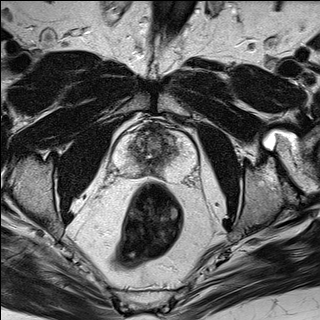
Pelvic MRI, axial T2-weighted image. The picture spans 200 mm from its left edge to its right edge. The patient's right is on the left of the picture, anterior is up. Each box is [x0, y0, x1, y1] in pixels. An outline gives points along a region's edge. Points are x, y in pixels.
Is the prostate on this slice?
Yes.
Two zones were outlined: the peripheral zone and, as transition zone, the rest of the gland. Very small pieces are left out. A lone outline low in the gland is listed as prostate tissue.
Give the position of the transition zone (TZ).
Outline 146,124 162,126 176,141 174,156 160,167 144,165 132,150 134,135.
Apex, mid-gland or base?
Mid-gland.
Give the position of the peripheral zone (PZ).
Outline 140,129 134,138 133,149 142,162 150,166 165,163 175,151 175,142 166,130 176,130 191,139 197,148 198,160 192,172 177,182 148,176 129,177 119,172 112,160 113,149 119,140.